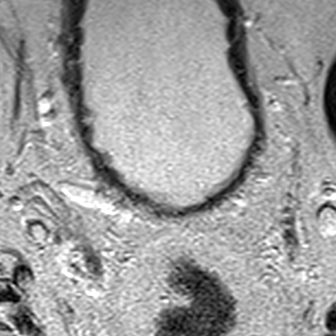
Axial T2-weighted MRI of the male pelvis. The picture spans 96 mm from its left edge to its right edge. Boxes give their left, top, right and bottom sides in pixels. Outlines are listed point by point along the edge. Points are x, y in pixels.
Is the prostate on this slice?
The prostate is not on this slice. The slice lies above the base of the gland.